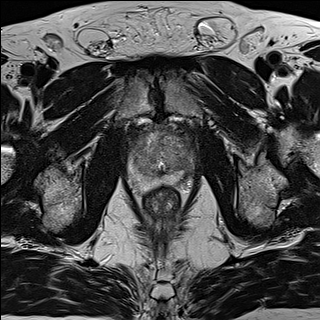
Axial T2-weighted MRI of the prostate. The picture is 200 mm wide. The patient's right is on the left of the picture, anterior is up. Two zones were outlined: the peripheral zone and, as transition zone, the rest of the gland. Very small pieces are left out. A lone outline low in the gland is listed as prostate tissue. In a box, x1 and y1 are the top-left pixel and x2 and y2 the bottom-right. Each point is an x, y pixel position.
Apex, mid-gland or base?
Apex.
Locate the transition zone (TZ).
Box x1=135 y1=129 x2=187 y2=174.
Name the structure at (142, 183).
The peripheral zone (PZ).